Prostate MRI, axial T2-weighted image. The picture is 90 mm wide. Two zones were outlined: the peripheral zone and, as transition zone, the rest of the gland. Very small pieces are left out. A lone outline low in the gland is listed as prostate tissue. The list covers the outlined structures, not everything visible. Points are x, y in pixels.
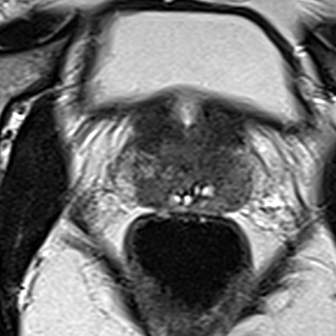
This slice is at the base. Position of the transition zone: (176, 164).